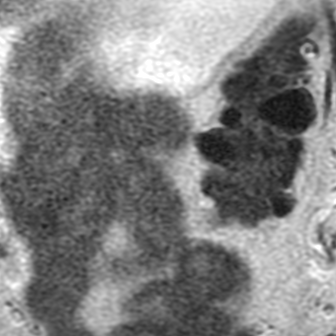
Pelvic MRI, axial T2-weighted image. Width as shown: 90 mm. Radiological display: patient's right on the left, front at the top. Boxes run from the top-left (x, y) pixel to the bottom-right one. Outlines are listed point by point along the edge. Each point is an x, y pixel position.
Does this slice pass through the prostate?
No. The slice lies above the base of the gland.